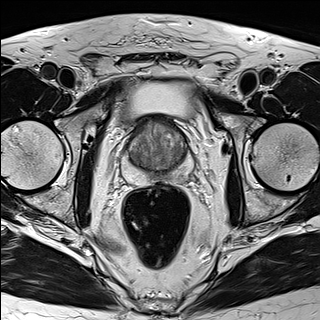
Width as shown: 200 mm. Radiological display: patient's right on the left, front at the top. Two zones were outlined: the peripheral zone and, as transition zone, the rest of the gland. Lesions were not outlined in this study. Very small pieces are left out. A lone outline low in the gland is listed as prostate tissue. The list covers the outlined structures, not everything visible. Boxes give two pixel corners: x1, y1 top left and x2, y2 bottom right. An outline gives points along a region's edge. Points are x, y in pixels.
Findings: Axial T2-weighted MRI of the prostate. Position of the peripheral zone (PZ): outline 184,141 193,161 192,171 185,181 181,183 158,181 137,186 130,184 123,178 120,162 127,149 130,158 138,166 154,171 161,171 168,169 182,157 185,152. The transition zone (TZ) is at box x1=127 y1=124 x2=185 y2=171. On this slice the prostate is 46 mm wide and 39 mm front to back. The peripheral zone is hyperintense to the transition zone.